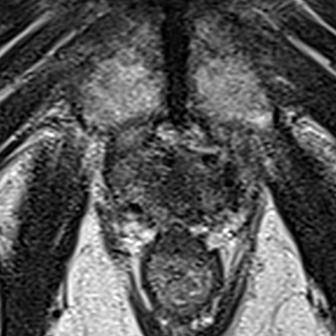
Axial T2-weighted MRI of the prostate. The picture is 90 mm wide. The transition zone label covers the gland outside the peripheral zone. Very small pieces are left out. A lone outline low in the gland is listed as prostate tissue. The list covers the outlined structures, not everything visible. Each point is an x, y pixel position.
{"level": "apex", "outlined prostate tissue": "(185, 184)"}